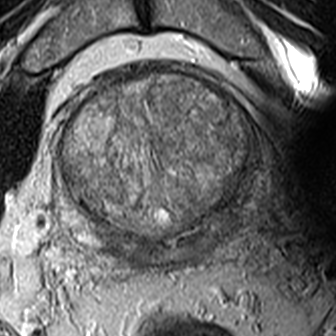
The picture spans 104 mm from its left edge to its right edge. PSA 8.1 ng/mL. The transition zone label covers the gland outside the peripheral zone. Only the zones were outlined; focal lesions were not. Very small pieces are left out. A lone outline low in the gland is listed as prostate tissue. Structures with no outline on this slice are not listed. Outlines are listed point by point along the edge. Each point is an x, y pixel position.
Findings: T2-weighted prostate MRI, transverse slice. Level: mid-gland. The peripheral zone is at outline (249, 144) (247, 182) (231, 226) (213, 248) (189, 263) (148, 267) (127, 257) (96, 257) (72, 240) (62, 222) (58, 171) (87, 212) (152, 236) (188, 228) (231, 193). Transition zone (TZ): outline (172, 70) (217, 90) (244, 120) (248, 147) (232, 194) (207, 219) (151, 237) (85, 213) (57, 165) (69, 120) (90, 94).